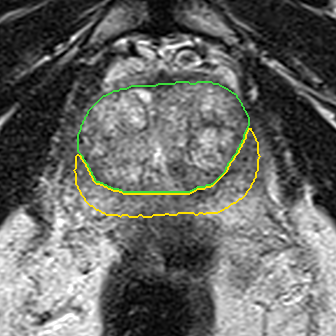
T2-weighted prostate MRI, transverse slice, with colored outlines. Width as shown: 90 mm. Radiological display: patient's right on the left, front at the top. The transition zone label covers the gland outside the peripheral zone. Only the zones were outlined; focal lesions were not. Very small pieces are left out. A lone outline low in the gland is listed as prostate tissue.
The yellow line outlines the peripheral zone. The green line outlines the transition zone (TZ).
The gland measures 51 mm transverse by 37 mm anteroposterior on this slice. About 75% of the gland's area here is transition zone.